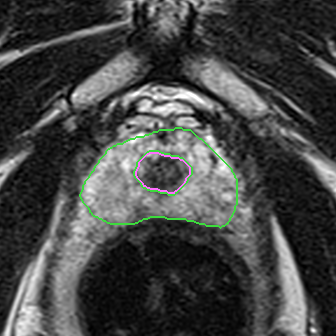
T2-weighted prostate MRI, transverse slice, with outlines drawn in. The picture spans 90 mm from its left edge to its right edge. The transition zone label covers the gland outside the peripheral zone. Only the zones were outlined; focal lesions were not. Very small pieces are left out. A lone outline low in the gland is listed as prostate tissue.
Outlines: Green: the peripheral zone (PZ). Magenta: the transition zone.
On this slice the prostate is 43 mm wide and 28 mm front to back. The transition zone makes up about 15% of the gland's cross-section. The peripheral zone has higher T2 signal than the transition zone.